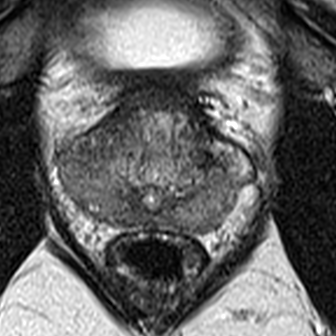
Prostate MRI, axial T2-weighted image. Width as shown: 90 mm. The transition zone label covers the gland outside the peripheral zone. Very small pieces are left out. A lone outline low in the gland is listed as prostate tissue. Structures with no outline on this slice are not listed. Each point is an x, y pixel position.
The slice passes through the prostate at the mid-gland. Peripheral zone (PZ): (211, 202). Position of the transition zone (TZ): (155, 157).